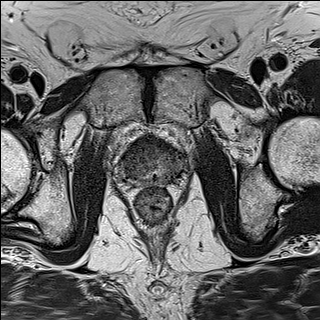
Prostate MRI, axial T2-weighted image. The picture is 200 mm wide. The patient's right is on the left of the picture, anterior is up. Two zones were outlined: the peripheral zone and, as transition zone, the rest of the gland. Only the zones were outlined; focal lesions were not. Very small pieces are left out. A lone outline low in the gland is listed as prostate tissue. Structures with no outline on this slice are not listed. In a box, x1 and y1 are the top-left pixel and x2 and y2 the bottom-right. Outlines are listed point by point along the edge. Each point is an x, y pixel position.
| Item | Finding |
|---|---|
| Peripheral zone (PZ) | outline 180,156 185,157 187,162 185,171 177,179 162,186 137,186 123,179 116,171 116,165 123,160 123,169 130,177 143,182 158,183 171,177 178,171 181,166 |
| Transition zone | box x1=122 y1=136 x2=181 y2=183 |